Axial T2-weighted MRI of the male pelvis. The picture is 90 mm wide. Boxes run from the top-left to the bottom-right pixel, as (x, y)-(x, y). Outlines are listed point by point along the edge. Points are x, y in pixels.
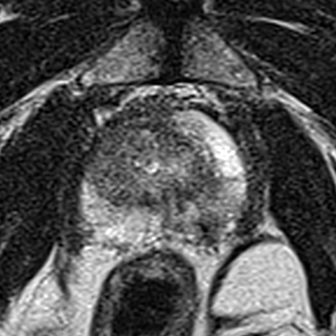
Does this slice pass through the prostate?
Yes.
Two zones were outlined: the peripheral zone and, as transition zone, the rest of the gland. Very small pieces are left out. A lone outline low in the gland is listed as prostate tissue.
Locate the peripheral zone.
(217, 208).
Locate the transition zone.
(140, 157).